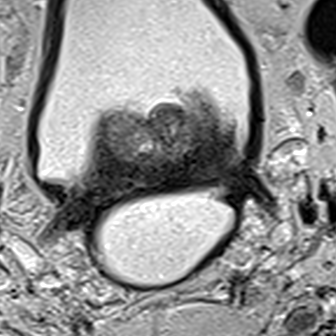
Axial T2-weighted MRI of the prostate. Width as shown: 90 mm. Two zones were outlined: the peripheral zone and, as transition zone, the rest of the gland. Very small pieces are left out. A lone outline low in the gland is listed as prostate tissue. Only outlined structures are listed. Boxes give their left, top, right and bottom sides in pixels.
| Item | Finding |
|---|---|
| Level | base |
| Transition zone | box left=112, top=101, right=193, bottom=164 |